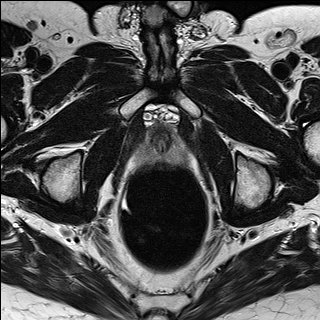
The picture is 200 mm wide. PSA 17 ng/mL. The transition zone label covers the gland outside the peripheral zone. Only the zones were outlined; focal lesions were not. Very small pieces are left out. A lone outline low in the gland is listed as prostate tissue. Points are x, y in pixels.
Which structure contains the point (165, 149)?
The prostate.
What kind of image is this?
T2-weighted prostate MRI, transverse slice.
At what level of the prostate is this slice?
Apex.